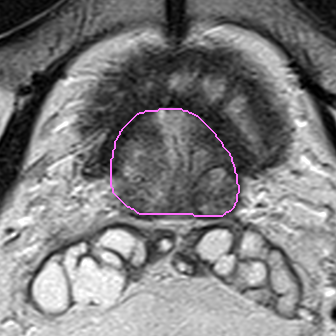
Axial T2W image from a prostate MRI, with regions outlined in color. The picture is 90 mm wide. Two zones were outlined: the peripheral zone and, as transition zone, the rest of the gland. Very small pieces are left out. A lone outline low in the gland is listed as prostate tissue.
Outlined in magenta: the transition zone (TZ).
This slice is at the base.